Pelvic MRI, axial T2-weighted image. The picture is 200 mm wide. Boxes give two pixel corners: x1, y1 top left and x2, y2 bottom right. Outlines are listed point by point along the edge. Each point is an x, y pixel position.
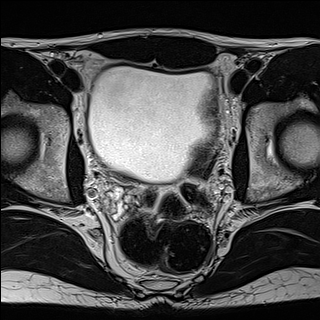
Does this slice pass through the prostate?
The prostate is not on this slice. The slice lies above the base of the gland.